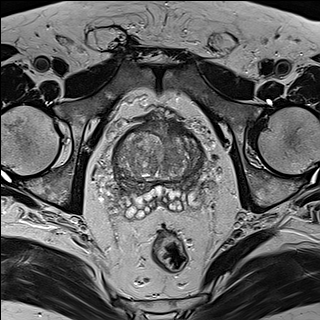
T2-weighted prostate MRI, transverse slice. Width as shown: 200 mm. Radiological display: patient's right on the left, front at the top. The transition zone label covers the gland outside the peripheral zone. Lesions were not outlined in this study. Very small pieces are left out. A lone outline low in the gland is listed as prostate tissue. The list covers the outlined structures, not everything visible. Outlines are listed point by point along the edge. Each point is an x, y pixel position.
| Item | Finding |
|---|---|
| Peripheral zone | right outline 114,160 121,173 129,179 139,183 153,184 142,192 131,191 121,187 116,180; left outline 201,168 196,180 193,183 183,188 170,187 162,184 155,184 182,179 195,173 |
| Transition zone (TZ) | outline 148,125 170,126 193,138 203,156 202,167 186,178 155,184 138,183 122,175 114,160 117,150 129,133 |